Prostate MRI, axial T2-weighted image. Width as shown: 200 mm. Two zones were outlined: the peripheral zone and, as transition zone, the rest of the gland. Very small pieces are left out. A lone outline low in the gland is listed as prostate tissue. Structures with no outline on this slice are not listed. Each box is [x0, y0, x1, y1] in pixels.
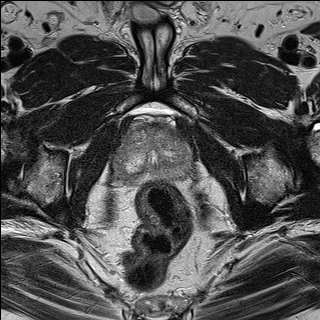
Findings: This slice is at the apex. Outlined prostate tissue: box [118, 126, 188, 184].